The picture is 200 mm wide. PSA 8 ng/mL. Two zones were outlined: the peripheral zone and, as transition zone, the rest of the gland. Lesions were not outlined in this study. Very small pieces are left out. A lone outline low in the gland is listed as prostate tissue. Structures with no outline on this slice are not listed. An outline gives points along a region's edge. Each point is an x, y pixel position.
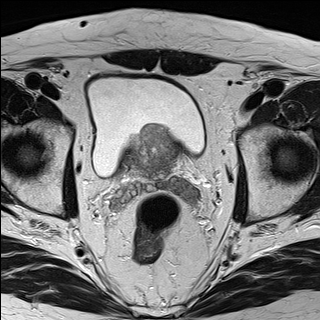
Axial T2W image from a prostate MRI. Level: base. Transition zone: outline 146,125 165,127 175,144 173,166 162,177 143,175 129,155 130,138.